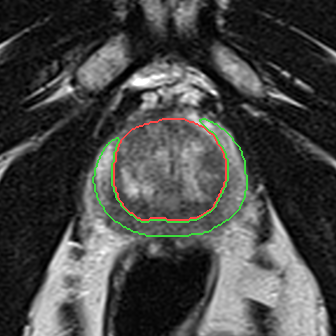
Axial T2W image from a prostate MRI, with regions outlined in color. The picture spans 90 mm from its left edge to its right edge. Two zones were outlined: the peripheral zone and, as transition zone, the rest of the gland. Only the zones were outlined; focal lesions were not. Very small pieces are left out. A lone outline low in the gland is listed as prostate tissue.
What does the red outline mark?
The transition zone.
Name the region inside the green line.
The peripheral zone (PZ).
About 65% of the gland's area here is transition zone.